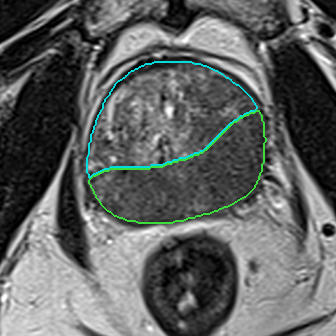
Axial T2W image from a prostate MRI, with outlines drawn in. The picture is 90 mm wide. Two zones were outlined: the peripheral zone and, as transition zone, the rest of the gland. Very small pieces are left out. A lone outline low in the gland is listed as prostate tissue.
- Outlined in green: the peripheral zone.
- Cyan: the transition zone.
The slice passes through the prostate at the mid-gland. On this slice the prostate is 49 mm wide and 44 mm front to back. About 55% of the gland's area here is transition zone.